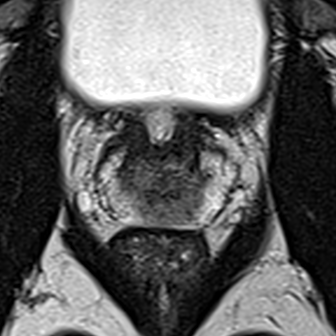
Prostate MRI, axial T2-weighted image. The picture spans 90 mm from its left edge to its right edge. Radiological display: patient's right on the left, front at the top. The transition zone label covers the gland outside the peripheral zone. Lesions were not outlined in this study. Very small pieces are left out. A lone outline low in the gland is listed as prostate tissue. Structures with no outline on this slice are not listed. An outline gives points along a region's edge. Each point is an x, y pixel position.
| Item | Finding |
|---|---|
| Level | base |
| Peripheral zone (PZ) | outline 197,142 217,151 231,170 229,192 201,227 193,230 133,228 120,223 105,206 98,185 98,170 107,155 129,146 124,159 124,182 131,194 155,214 172,214 185,209 194,200 199,186 |
| Transition zone (TZ) | outline 172,141 196,142 199,187 186,209 154,214 126,187 124,158 132,146 |
| Peripheral zone signal | hyperintense to the transition zone |